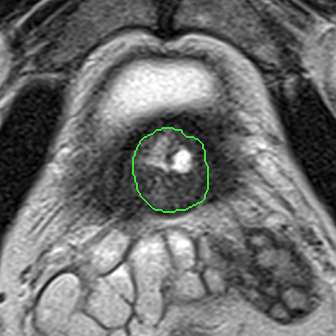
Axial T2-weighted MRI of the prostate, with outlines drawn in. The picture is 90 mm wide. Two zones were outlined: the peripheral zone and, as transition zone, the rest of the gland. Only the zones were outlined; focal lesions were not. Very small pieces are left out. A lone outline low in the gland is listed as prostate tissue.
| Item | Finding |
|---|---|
| Green | transition zone |
This slice is at the base.